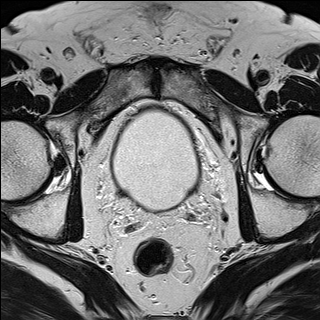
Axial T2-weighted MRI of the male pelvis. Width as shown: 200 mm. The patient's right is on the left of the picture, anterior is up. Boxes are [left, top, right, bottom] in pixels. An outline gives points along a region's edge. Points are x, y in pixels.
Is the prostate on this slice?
The prostate is not on this slice. The slice is superior to the prostate base.